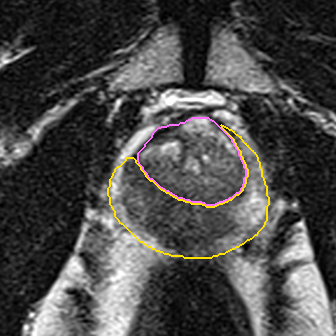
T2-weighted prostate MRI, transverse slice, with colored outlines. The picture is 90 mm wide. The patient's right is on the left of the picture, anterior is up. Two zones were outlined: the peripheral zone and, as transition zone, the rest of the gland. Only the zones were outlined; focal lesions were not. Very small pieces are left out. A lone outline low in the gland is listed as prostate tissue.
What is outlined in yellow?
The peripheral zone.
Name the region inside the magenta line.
The transition zone (TZ).
This slice is at the mid-gland.